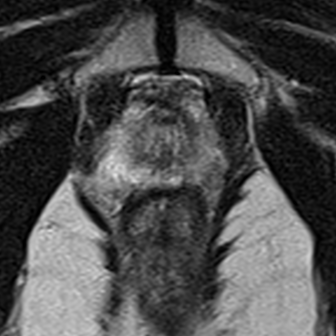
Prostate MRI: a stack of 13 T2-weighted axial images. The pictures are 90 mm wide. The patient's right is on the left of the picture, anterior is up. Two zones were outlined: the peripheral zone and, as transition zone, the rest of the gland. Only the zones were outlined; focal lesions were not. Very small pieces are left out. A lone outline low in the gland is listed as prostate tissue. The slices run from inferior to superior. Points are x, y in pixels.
Picture 1, apex. Transition zone: (168, 135).
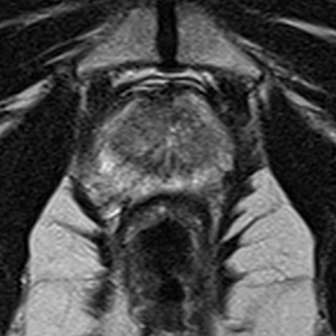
Picture 2, apex. The transition zone is at (162, 135).
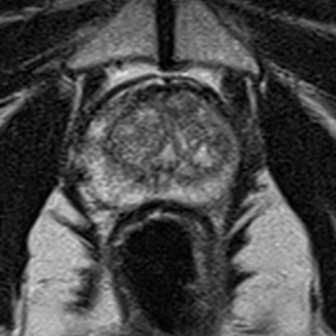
Picture 3, apex. Position of the transition zone: (167, 139).
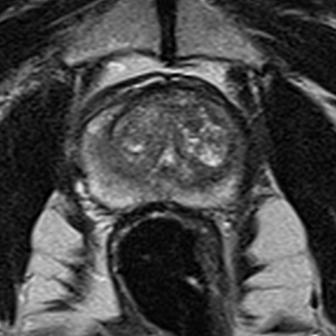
Picture 4, mid-gland. Transition zone: (171, 130).
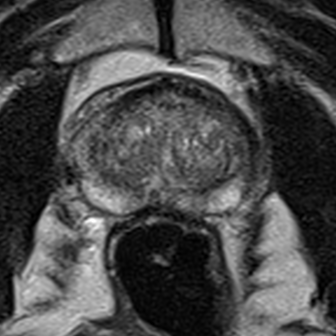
Picture 5, mid-gland. The transition zone is at (184, 140).
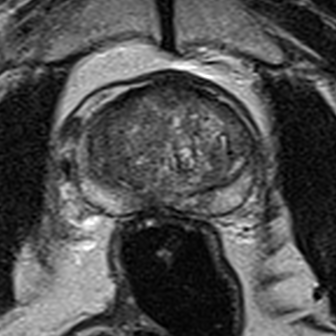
Picture 6, mid-gland. Transition zone: (168, 140).
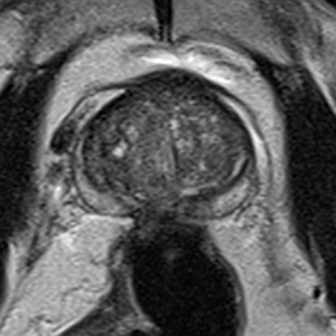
Picture 7, mid-gland. Transition zone: (174, 141).
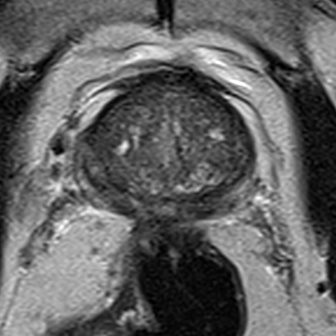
Picture 8, mid-gland. Position of the transition zone: (164, 140).
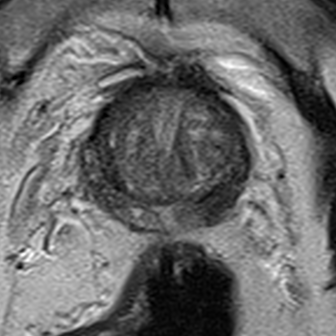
Picture 9, mid-gland. Position of the transition zone: (166, 143).
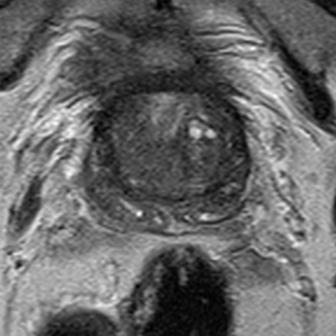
Picture 10, base. Position of the transition zone: (181, 143).
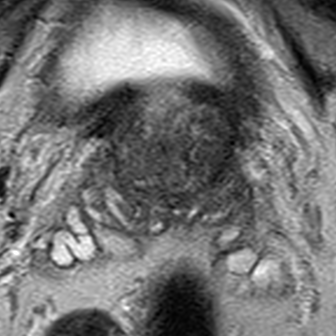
Picture 11, base. Transition zone: (166, 142).
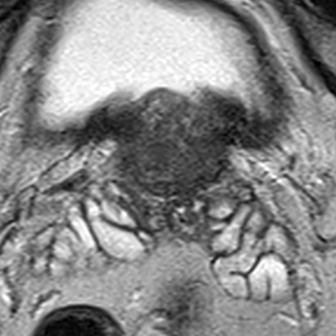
Picture 12, base. Transition zone: (170, 145).
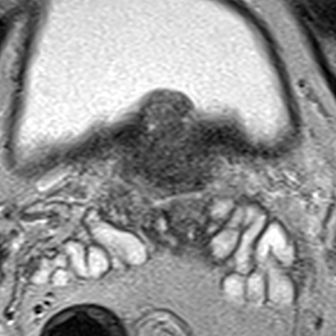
Picture 13, base. Transition zone: (165, 145).
{"gland": "44 x 39 mm (transverse x anteroposterior) at its widest", "transition zone": "about 70% of the outlined gland"}